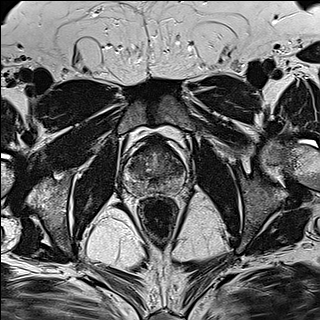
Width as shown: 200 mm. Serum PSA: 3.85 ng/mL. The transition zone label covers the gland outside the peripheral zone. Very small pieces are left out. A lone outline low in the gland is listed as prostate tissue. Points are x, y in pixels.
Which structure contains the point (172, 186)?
The peripheral zone (PZ).
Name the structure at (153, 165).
The transition zone (TZ).
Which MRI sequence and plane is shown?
Axial T2-weighted MRI of the prostate.